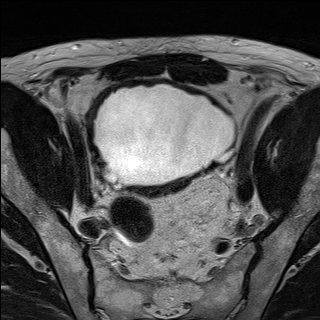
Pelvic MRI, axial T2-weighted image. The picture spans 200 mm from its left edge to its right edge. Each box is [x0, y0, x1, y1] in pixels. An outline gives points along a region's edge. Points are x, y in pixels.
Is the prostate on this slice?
This slice does not pass through the prostate. The slice lies above the base of the gland.